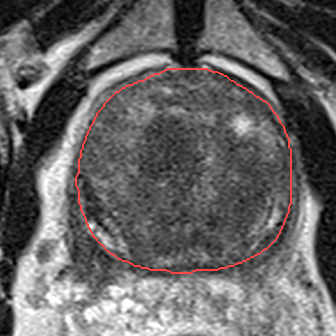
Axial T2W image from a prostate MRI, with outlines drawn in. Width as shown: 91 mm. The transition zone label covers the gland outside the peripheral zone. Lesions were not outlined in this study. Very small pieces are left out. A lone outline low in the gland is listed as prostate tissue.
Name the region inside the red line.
The transition zone.